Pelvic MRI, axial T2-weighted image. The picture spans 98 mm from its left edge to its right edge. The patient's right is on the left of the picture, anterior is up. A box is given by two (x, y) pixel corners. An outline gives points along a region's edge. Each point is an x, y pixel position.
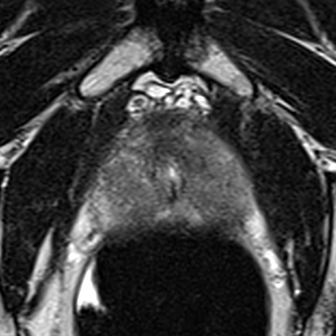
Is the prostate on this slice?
Yes.
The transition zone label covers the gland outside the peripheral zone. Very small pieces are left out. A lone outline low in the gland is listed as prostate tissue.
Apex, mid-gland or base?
Apex.
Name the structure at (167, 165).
The prostate.